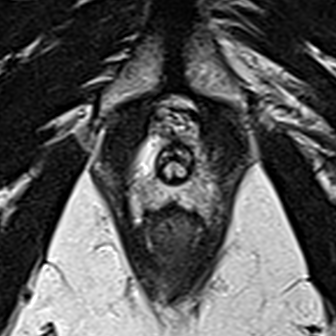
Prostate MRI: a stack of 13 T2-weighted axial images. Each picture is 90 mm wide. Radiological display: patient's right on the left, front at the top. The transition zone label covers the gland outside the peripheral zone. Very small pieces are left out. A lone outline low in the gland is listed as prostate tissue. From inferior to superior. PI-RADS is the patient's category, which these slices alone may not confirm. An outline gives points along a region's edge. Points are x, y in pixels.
Picture 1, apex. The peripheral zone is at outline 166,135 192,138 204,146 218,178 218,188 208,203 197,208 176,203 148,205 136,195 132,184 136,150 146,140.
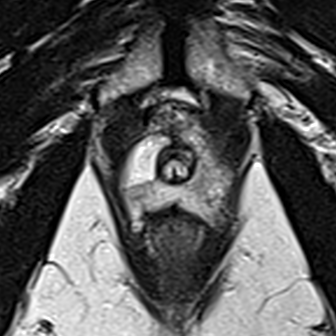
Picture 2, apex. The peripheral zone is at outline 188,126 206,133 229,166 232,183 222,207 209,215 184,208 139,212 129,207 118,189 122,160 141,138 159,131 174,141 160,158 162,176 171,182 189,179 195,158 181,144 181,131.
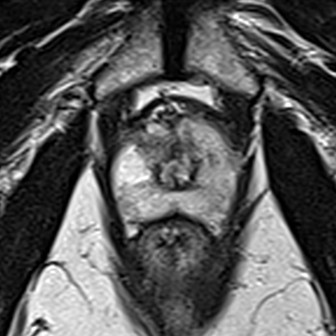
Picture 3, apex. Position of the peripheral zone: outline 184,118 213,125 235,157 230,214 220,223 177,211 154,220 125,218 110,186 110,166 122,143 144,123 159,123 168,146 150,172 164,186 179,188 192,181 198,166 193,148 177,134.
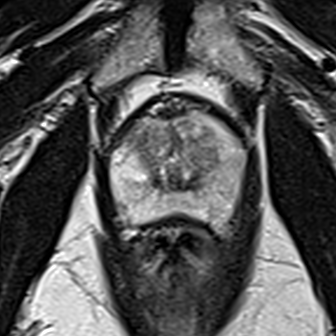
Picture 4, apex. Peripheral zone: outline 144,120 139,153 148,162 155,183 166,191 179,191 195,182 218,157 216,122 232,131 243,149 246,167 237,209 229,222 209,226 184,215 170,215 157,222 132,224 120,217 108,193 106,169 118,140 132,124.
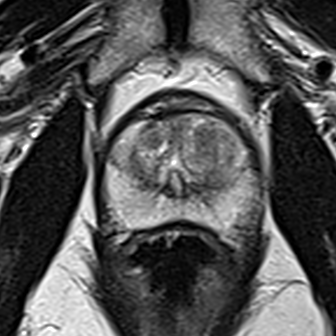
Picture 5, mid-gland. Peripheral zone: outline 143,119 146,123 134,142 136,173 154,194 179,198 228,184 252,161 260,185 255,212 230,229 213,229 190,217 173,217 150,226 130,226 115,219 101,195 101,176 120,133.
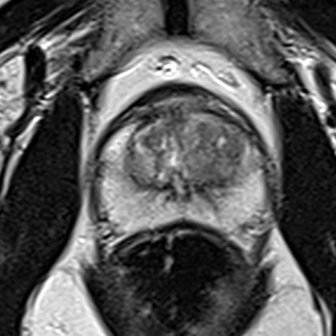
Picture 6, mid-gland. The peripheral zone is at outline 137,121 125,144 127,164 137,184 160,194 184,194 225,182 239,168 250,143 265,181 264,201 255,217 231,231 211,229 191,219 174,219 135,231 109,219 97,196 97,168 108,143.
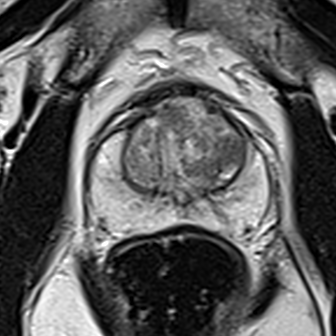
Picture 7, mid-gland. Peripheral zone: outline 128,125 125,169 132,183 147,196 175,203 188,203 223,189 243,165 247,136 267,178 260,216 250,226 229,233 193,222 147,233 118,233 108,228 92,200 92,166 108,138.
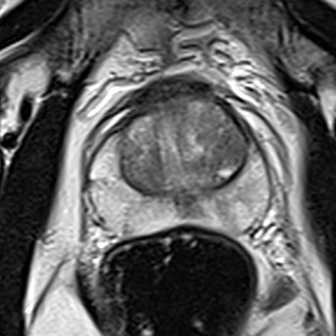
Picture 8, mid-gland. Position of the peripheral zone: outline 122,126 127,140 120,169 145,196 181,196 225,182 246,157 249,139 267,176 267,202 258,221 236,233 200,224 178,224 143,236 111,231 94,209 90,173 99,150.
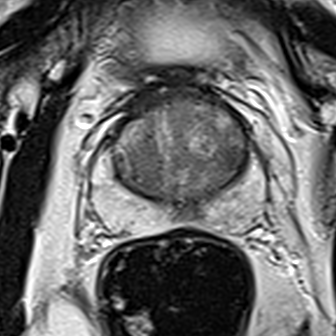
Picture 9, mid-gland. The peripheral zone is at outline 114,136 115,171 124,184 153,201 210,193 239,173 252,146 265,176 260,216 234,233 200,224 178,224 143,236 127,236 108,228 94,207 90,180 101,150.
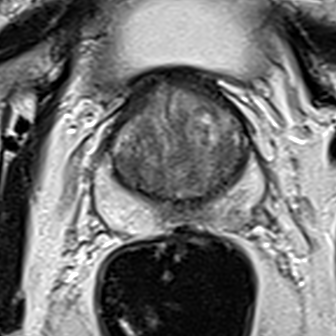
Picture 10, base. Position of the peripheral zone: outline 244,136 260,169 262,193 243,224 232,229 180,224 134,236 116,231 99,216 92,180 107,150 115,171 133,189 187,201 227,180 243,158.
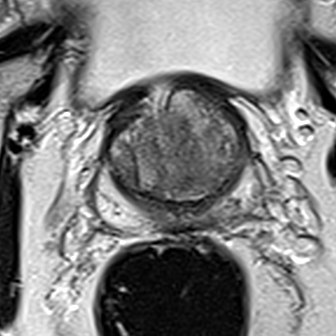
Picture 11, base. Peripheral zone: outline 244,148 253,162 258,190 248,210 230,222 185,233 155,233 125,231 101,214 97,180 106,160 118,183 138,198 191,205 220,190 239,164.
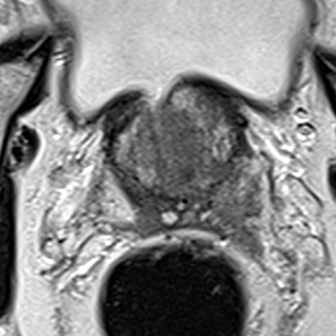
Picture 12, base. The transition zone is at outline 185,89 230,116 248,176 223,205 146,207 126,192 113,162 120,117.
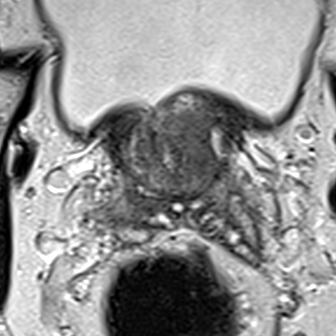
Picture 13, base. The transition zone is at outline 182,95 221,117 224,165 201,192 160,197 133,179 121,134 132,118.
At its widest the gland measures about 48 mm transverse by 36 mm anteroposterior. About 55% of the outlined gland is transition zone. The peripheral zone accounts for about 45% of the outlined gland volume. Assessment category: PI-RADS 1 (clinically significant cancer highly unlikely).